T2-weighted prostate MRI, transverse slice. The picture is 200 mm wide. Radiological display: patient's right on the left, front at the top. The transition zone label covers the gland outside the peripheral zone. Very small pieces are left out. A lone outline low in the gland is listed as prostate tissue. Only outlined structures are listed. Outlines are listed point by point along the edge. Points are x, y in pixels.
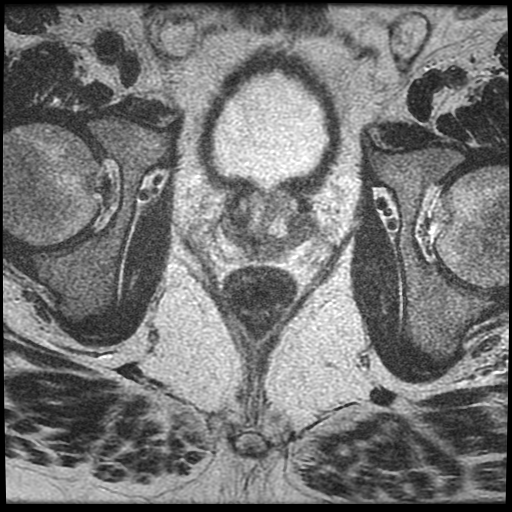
Level: base. Position of the peripheral zone (PZ): outline 220,221 224,224 227,238 242,253 248,256 265,256 288,250 316,235 309,246 283,262 252,263 231,261 224,258 215,245 214,233. The transition zone is at outline 252,186 296,194 319,233 282,253 241,254 224,236 219,219. The gland measures 40 mm transverse by 29 mm anteroposterior on this slice. About 80% of the gland's area here is transition zone. The peripheral zone is hyperintense to the transition zone.